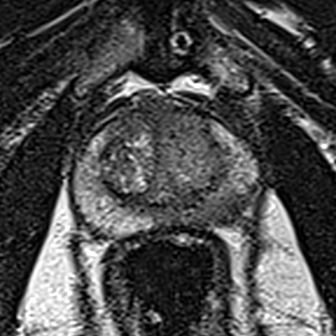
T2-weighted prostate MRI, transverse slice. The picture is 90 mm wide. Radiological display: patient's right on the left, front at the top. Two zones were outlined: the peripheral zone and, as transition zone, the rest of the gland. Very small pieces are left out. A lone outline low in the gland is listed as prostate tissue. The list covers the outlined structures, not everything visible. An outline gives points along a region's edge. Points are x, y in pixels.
- The slice passes through the prostate at the mid-gland.
- Position of the peripheral zone: outline (206, 117) (259, 156) (259, 183) (238, 216) (218, 226) (165, 226) (126, 237) (108, 235) (85, 217) (75, 195) (77, 175) (91, 140) (113, 124) (119, 139) (103, 157) (103, 171) (121, 193) (173, 205) (215, 184) (222, 177) (224, 155) (213, 144).
- The transition zone is at outline (186, 111) (205, 116) (213, 143) (224, 154) (216, 184) (174, 205) (136, 200) (110, 185) (103, 156) (119, 138) (115, 121) (131, 114).
- The gland measures 50 mm transverse by 34 mm anteroposterior on this slice.
- About 50% of the gland's area here is transition zone.